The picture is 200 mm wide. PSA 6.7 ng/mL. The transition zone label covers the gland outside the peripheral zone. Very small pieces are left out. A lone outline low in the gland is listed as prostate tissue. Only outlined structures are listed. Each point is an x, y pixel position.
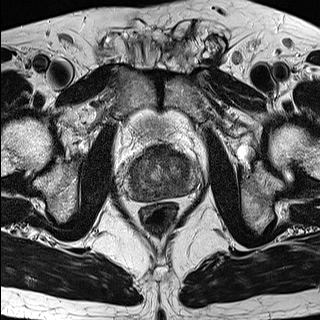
- Axial T2W image from a prostate MRI.
- Peripheral zone (PZ): (187, 186).
- The transition zone (TZ) is at (158, 169).
- The gland measures 44 mm transverse by 34 mm anteroposterior on this slice.